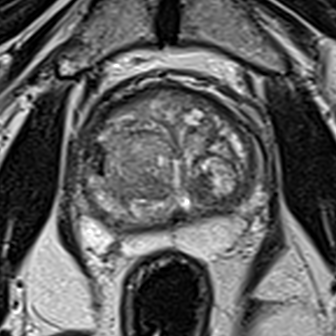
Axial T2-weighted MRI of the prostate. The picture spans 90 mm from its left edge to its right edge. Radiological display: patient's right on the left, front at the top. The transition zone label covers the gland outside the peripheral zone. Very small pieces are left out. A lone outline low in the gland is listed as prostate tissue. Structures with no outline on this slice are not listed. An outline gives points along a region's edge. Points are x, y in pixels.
{"peripheral zone (PZ)": "outline 251,137 259,146 264,175 259,208 241,234 226,248 204,253 176,244 161,244 133,253 94,253 82,243 75,224 75,177 82,182 85,201 112,223 162,225 204,221 232,211 241,204 255,164", "transition zone (TZ)": "outline 170,84 241,119 257,158 250,190 241,207 205,223 111,225 80,196 82,133 124,97", "transition zone share": "about 75% of the gland's area", "peripheral zone signal": "hyperintense to the transition zone"}